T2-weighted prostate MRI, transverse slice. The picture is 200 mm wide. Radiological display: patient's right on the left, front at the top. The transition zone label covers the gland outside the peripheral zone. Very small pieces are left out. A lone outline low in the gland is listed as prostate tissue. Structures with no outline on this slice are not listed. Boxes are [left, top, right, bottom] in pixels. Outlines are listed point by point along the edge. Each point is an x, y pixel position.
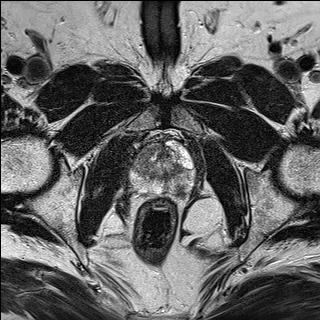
Findings: The peripheral zone (PZ) is at outline 166,141 177,141 189,153 194,163 195,177 190,191 184,195 168,192 139,195 130,179 132,166 138,172 152,178 168,178 176,172 178,162 166,148. Position of the transition zone: box [133, 141, 178, 178]. On this slice the prostate is 41 mm wide and 34 mm front to back. About 40% of the gland's area here is transition zone. The peripheral zone has higher T2 signal than the transition zone.